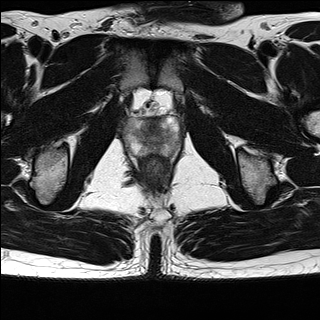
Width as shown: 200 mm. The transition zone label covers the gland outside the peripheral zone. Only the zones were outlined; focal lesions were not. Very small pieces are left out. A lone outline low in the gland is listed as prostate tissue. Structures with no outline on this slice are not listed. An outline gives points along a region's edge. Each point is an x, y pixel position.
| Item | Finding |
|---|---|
| Study | Axial T2W image from a prostate MRI |
| Peripheral zone | outline (163, 116) (173, 116) (177, 118) (180, 123) (180, 141) (179, 146) (174, 154) (172, 156) (164, 156) (159, 153) (150, 153) (146, 156) (134, 155) (125, 141) (126, 126) (128, 122) (133, 119) (144, 119) (136, 131) (136, 139) (144, 146) (156, 147) (161, 145) (169, 135) (168, 131) (162, 125) |
| Transition zone (TZ) | outline (163, 116) (162, 124) (168, 130) (168, 139) (157, 147) (146, 147) (140, 144) (136, 140) (135, 133) (144, 119) (148, 120) |
| Gland size | 34 x 25 mm (transverse x anteroposterior) |
| Transition zone share | about 40% of the gland's area |
| Peripheral zone signal | hyperintense to the transition zone |